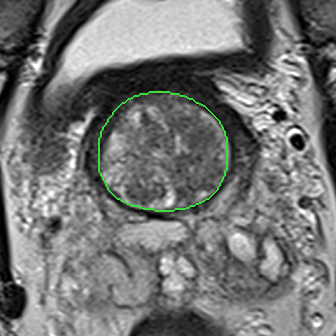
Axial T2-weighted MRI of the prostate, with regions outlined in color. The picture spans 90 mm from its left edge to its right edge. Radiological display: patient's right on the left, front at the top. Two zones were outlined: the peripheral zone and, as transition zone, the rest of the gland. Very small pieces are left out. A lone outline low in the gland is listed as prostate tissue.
Outlines: Outlined in green: the transition zone (TZ).